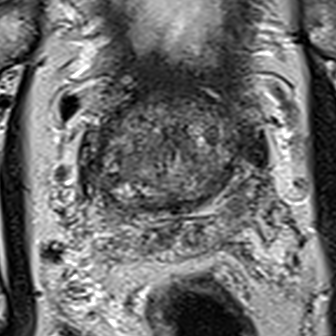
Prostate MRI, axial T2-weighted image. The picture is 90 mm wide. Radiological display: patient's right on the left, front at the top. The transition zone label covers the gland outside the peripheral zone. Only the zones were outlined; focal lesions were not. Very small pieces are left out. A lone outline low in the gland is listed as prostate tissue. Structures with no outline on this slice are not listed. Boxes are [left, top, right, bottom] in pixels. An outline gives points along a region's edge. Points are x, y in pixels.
- Level: base.
- The peripheral zone is at outline 243,124 256,137 266,175 259,211 242,235 180,261 137,261 105,242 88,185 88,163 101,131 98,164 117,197 141,209 176,209 205,205 217,194 240,154.
- The transition zone (TZ) is at box [98, 86, 242, 209].
- About 60% of the gland's area here is transition zone.